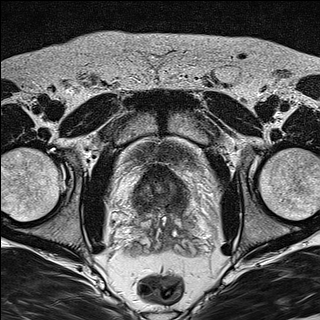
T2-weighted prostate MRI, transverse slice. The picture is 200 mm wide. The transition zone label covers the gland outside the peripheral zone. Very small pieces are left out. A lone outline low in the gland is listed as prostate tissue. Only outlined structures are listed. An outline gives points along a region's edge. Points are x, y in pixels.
Level: base. Position of the peripheral zone: outline 156,163 177,170 193,184 198,202 192,212 171,218 132,210 127,202 131,186, with a gap at outline 155,166 167,169 182,182 186,199 178,209 143,209 137,205 137,188. The transition zone (TZ) is at outline 155,166 167,169 182,182 186,199 178,209 143,209 137,205 137,188. The transition zone makes up about 60% of the gland's cross-section. The peripheral zone has higher T2 signal than the transition zone.